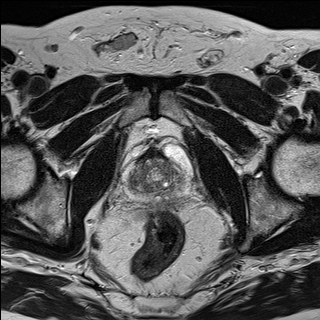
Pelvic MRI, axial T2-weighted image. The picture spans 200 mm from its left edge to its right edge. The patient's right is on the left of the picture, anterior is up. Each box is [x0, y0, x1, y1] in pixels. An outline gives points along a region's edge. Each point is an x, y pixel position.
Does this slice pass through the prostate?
Yes.
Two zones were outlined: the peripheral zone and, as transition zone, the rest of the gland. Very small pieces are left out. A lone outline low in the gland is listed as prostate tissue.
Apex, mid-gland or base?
Mid-gland.
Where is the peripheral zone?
Outline 169,143 177,145 184,152 192,168 193,179 189,190 178,196 165,197 148,203 133,201 125,190 123,174 127,167 136,161 129,175 130,183 136,190 142,193 166,192 174,188 178,183 180,174 176,167 168,160 163,149.
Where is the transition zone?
Outline 149,153 164,155 176,166 181,179 175,188 141,194 131,186 131,169 139,158.